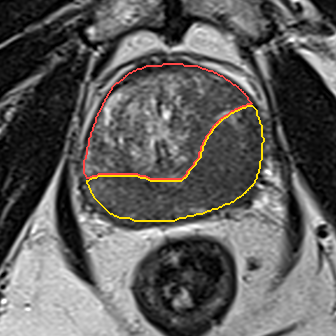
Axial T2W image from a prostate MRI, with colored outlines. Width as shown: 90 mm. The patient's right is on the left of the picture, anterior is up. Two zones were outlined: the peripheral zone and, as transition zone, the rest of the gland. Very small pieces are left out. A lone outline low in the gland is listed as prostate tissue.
The yellow line outlines the peripheral zone (PZ). Outlined in red: the transition zone (TZ).
The slice passes through the prostate at the mid-gland. The gland measures 49 mm transverse by 43 mm anteroposterior on this slice. About 60% of the gland's area here is transition zone.